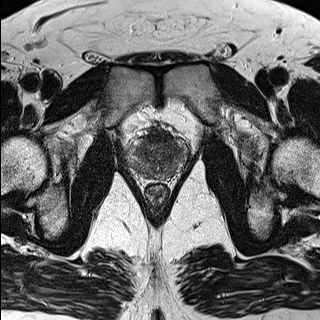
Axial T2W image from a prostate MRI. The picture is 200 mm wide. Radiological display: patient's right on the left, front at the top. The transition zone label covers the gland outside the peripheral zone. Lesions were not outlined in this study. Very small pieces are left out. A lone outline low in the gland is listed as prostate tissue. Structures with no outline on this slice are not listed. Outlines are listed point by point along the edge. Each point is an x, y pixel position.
- Level: mid-gland.
- Peripheral zone: outline 138,138 142,138 139,146 139,155 141,159 150,166 160,165 169,159 172,153 171,141 177,139 182,143 185,152 184,158 180,167 171,177 163,180 156,178 153,179 139,176 134,172 130,165 129,158 132,144.
- Transition zone (TZ): outline 147,134 166,134 175,138 171,142 172,154 167,162 149,166 141,160 139,145 142,139 139,138.
- The gland measures 35 mm transverse by 29 mm anteroposterior on this slice.
- The transition zone makes up about 45% of the gland's cross-section.
- The peripheral zone is hyperintense to the transition zone.